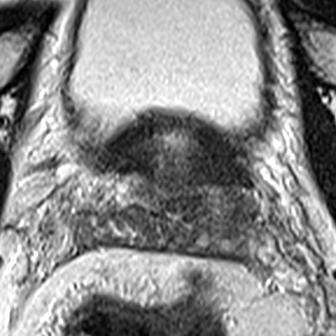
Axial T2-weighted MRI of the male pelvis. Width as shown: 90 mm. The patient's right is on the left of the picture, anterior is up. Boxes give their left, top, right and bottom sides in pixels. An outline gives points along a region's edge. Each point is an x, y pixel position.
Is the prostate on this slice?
Yes.
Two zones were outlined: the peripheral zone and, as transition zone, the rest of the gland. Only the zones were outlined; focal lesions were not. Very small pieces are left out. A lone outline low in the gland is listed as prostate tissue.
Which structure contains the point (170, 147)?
The transition zone.
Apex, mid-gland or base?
Base.